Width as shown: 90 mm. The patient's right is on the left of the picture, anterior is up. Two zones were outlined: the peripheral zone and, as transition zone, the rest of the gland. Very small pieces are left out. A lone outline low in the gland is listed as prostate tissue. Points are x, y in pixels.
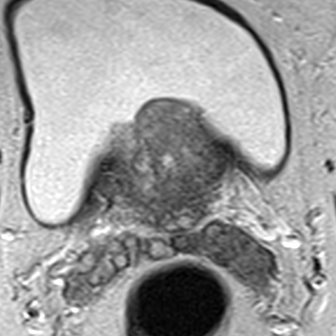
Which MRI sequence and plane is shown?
Axial T2W image from a prostate MRI.
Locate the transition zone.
(165, 164).
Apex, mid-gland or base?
Base.